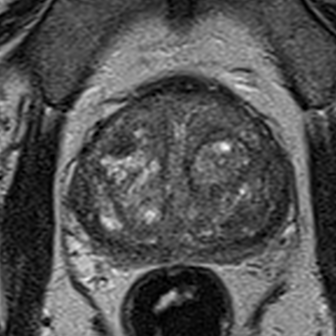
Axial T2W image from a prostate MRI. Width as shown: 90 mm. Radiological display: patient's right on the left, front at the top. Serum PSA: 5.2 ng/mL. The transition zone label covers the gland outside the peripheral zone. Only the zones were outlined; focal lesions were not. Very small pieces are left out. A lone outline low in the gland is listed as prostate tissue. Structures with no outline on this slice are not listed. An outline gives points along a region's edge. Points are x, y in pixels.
- This slice is at the mid-gland.
- The peripheral zone (PZ) is at outline (272, 226) (272, 235) (267, 243) (254, 255) (244, 259) (171, 259) (165, 262) (126, 262) (118, 259) (100, 248) (83, 230) (122, 248) (139, 248) (144, 245) (213, 248) (248, 241) (263, 234).
- The transition zone is at outline (170, 88) (227, 95) (275, 143) (284, 206) (264, 235) (214, 249) (121, 249) (77, 221) (72, 183) (101, 131) (125, 105).
- On this slice the prostate is 56 mm wide and 46 mm front to back.
- The transition zone makes up about 90% of the gland's cross-section.